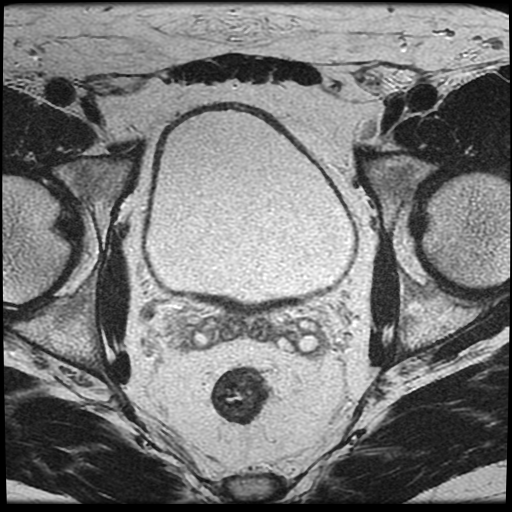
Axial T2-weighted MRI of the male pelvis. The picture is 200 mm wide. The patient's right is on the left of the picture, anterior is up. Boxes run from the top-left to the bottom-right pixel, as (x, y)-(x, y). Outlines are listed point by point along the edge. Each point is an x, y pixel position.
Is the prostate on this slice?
This slice does not pass through the prostate. The slice is superior to the prostate base.